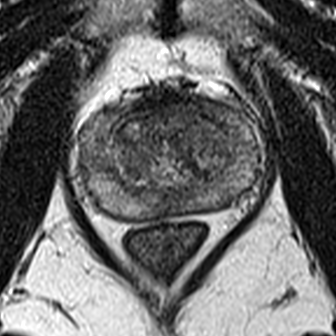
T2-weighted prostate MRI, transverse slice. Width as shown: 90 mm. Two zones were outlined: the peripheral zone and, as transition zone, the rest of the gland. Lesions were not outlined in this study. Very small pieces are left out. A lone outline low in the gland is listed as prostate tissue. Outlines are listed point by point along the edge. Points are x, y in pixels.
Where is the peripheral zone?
Outline 193,98 231,109 250,128 255,169 246,190 212,210 170,212 149,219 118,219 99,209 80,167 82,138 101,112 123,102 131,103 118,117 110,136 110,164 121,184 133,191 188,191 222,173 229,159 229,141 220,125.
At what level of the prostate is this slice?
Mid-gland.
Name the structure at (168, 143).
The transition zone.